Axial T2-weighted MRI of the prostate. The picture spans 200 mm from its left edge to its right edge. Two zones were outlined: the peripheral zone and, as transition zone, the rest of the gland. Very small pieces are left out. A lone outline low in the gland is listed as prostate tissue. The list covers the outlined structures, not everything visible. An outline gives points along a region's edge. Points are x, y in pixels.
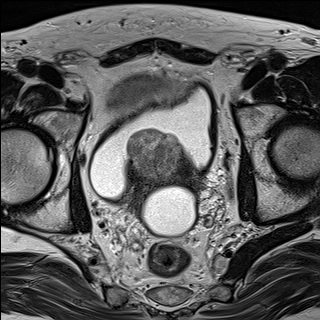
The slice passes through the prostate at the base. The transition zone is at outline (147, 128) (174, 137) (181, 147) (180, 163) (162, 180) (141, 176) (128, 151) (130, 138).